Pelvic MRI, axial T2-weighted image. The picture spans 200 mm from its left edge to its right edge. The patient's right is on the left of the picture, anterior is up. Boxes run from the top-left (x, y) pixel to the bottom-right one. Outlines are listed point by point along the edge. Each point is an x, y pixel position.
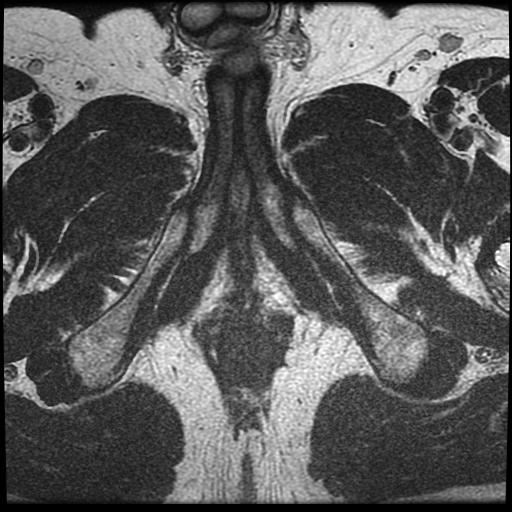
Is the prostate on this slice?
No. The slice is inferior to the prostate apex.